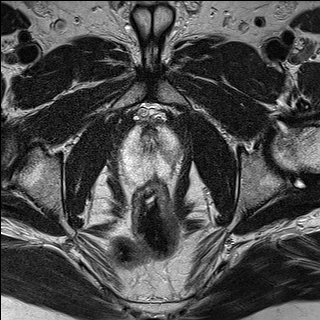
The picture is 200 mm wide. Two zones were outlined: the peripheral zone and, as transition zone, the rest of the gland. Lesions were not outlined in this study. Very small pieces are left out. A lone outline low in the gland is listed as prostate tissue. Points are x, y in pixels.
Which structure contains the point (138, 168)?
The peripheral zone (PZ).
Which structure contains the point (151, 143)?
The transition zone.
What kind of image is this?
Axial T2-weighted MRI of the prostate.